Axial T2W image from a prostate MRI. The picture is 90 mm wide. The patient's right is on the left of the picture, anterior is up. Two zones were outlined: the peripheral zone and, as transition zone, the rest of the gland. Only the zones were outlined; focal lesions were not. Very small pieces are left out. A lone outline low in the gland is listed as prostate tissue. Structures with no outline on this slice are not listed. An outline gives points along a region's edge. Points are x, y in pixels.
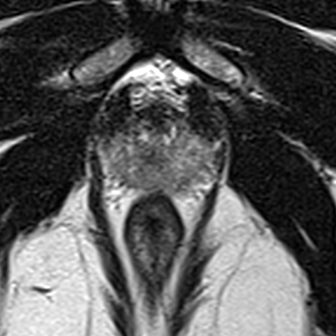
The slice passes through the prostate at the apex. The peripheral zone is at outline 176,126 189,130 199,140 203,156 201,167 187,181 166,188 150,188 131,184 115,172 110,150 120,132 138,128 134,140 138,156 147,165 158,167 173,156. The transition zone (TZ) is at outline 153,123 170,123 178,129 173,157 159,167 146,165 134,146 138,129.